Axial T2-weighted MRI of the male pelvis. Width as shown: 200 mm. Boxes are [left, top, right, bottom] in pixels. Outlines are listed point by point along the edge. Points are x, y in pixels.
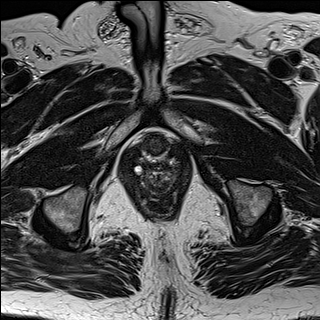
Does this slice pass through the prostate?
No. The slice is inferior to the prostate apex.